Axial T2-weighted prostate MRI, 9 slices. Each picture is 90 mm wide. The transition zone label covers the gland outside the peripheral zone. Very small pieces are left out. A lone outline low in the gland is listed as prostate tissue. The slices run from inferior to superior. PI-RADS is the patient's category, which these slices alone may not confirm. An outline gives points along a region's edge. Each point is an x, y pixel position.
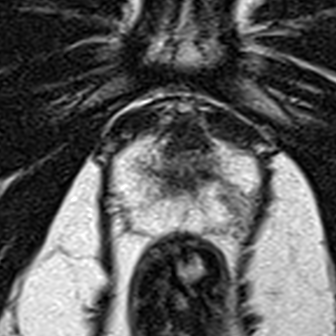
Picture 1, apex. The peripheral zone is at outline 148,133 180,143 185,152 170,169 182,182 201,176 209,145 229,140 250,150 262,171 251,212 214,234 155,238 127,224 115,202 115,165 127,143.
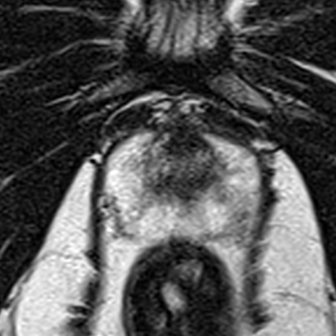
Picture 2, apex. The peripheral zone is at outline 146,130 171,138 156,149 153,166 175,186 195,186 210,171 210,152 195,136 215,132 246,148 261,172 248,219 184,244 156,242 123,222 105,201 102,176 118,147.
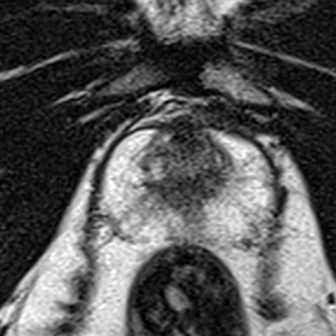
Picture 3, mid-gland. Position of the peripheral zone: outline 144,129 164,132 148,149 148,176 176,199 203,198 225,173 220,149 203,131 234,129 250,136 269,152 281,174 276,210 257,229 230,241 128,236 104,208 101,179 115,148.
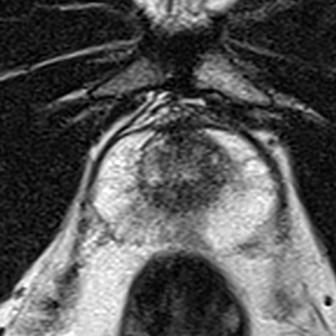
Picture 4, mid-gland. Peripheral zone: outline 141,129 156,132 143,152 143,178 171,206 197,208 225,183 227,154 204,129 231,131 260,148 276,181 274,205 250,234 229,245 121,241 97,220 92,188 113,146.
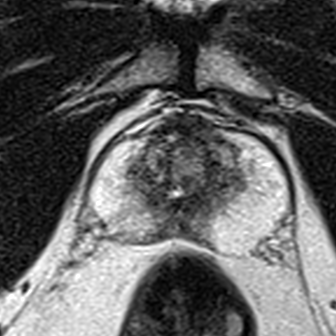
Picture 5, mid-gland. The peripheral zone is at outline 146,131 152,132 138,159 141,183 158,205 178,215 200,215 232,190 236,158 217,131 238,131 262,143 278,157 290,181 288,207 274,231 247,250 216,252 172,238 131,241 104,227 89,198 92,176 106,155.
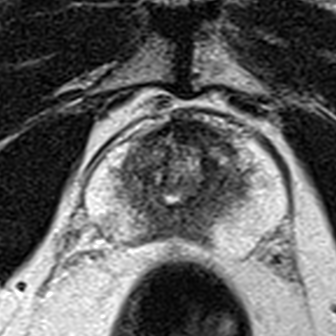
Picture 6, mid-gland. Peripheral zone: outline 204,119 253,134 281,162 288,179 288,207 262,247 243,257 226,257 179,236 125,243 97,227 85,203 87,181 113,150 146,129 153,130 134,149 129,161 127,188 156,224 172,231 191,231 226,208 241,185 241,161 225,138 202,124.
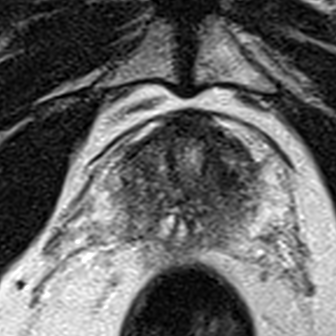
Picture 7, base. Position of the peripheral zone: outline 135,138 140,139 127,156 122,173 122,192 132,212 145,225 162,234 200,238 219,231 234,218 250,193 250,165 239,146 246,140 268,145 281,158 285,169 283,203 269,224 257,234 226,250 195,250 167,238 134,238 121,234 108,226 99,214 94,202 94,183 113,152.
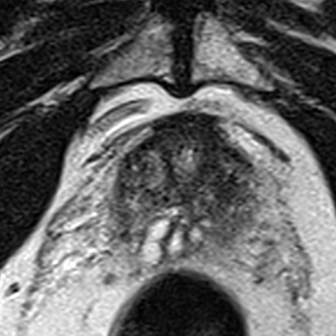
Picture 8, base. Transition zone: outline 183,117 221,128 240,152 250,171 240,206 160,209 126,197 126,156.
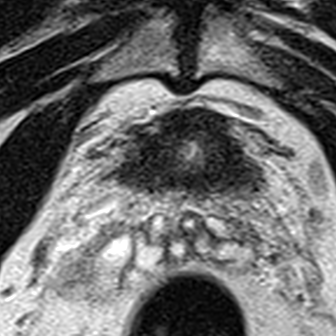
Picture 9, base. The transition zone is at outline 183,125 206,128 226,146 226,165 204,186 181,183 159,164 161,139.
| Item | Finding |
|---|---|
| Gland | 54 x 37 mm (transverse x anteroposterior) at its widest |
| Transition zone | about 40% of the outlined gland |
| PI-RADS | 3 (equivocal for clinically significant cancer) |